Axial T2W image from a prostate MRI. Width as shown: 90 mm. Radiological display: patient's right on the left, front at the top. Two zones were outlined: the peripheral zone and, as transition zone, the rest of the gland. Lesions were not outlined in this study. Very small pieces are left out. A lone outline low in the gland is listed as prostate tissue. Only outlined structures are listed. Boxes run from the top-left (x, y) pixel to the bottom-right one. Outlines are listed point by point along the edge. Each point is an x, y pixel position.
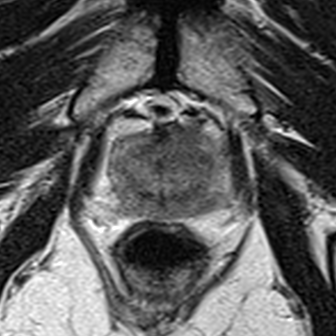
Position of the peripheral zone (PZ): outline 162,124 205,132 217,153 220,194 199,217 136,214 109,183 114,142, except outline 150,141 196,144 207,170 203,188 167,205 132,191 121,176 123,157. The transition zone (TZ) is at box (122, 142) to (206, 204).